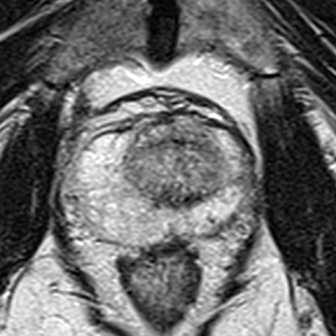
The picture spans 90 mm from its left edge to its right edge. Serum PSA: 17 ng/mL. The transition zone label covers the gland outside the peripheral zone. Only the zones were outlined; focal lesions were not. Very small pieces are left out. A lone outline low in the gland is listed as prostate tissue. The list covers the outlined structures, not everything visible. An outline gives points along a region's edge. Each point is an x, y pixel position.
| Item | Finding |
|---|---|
| Study | Axial T2-weighted MRI of the prostate |
| Peripheral zone | outline 208,123 222,126 245,159 243,197 226,223 207,233 176,231 149,246 94,237 70,191 73,165 90,144 109,132 128,133 133,147 126,172 142,191 161,200 202,200 229,180 229,165 211,142 |
| Transition zone | outline 186,118 208,126 230,181 203,201 153,199 128,179 132,143 119,131 |
| Gland size | 47 x 34 mm (transverse x anteroposterior) |
| Peripheral zone signal | hyperintense to the transition zone |